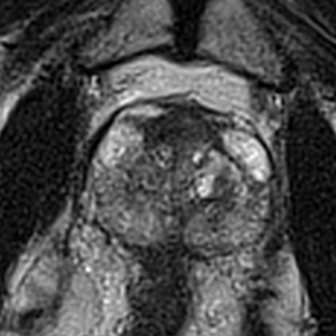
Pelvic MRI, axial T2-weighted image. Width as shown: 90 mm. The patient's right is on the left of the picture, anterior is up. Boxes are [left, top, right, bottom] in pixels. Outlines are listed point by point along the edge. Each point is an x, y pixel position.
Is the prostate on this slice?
Yes.
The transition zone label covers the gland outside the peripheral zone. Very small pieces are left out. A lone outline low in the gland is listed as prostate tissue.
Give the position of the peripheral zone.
Outline 130,123 140,123 144,133 127,156 130,179 155,204 172,210 189,210 224,195 232,183 232,164 220,150 220,133 225,127 252,135 270,164 270,207 261,227 225,248 133,242 113,233 95,207 92,170 101,143.
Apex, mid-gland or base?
Mid-gland.
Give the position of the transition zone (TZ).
Box [127, 114, 232, 210].